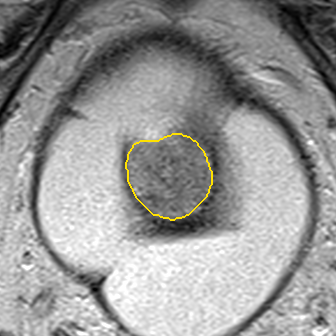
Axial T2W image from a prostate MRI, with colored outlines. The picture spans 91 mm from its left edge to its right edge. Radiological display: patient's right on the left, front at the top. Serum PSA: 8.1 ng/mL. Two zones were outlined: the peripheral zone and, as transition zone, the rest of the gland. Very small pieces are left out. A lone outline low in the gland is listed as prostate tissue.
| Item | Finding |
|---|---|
| Yellow | transition zone (TZ) |
This slice is at the base.